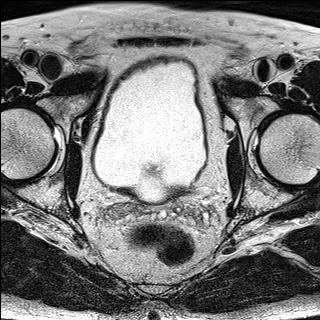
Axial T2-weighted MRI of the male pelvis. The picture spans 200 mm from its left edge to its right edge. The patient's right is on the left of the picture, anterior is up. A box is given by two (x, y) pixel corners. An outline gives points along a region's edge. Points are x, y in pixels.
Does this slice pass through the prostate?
No. The slice is superior to the prostate base.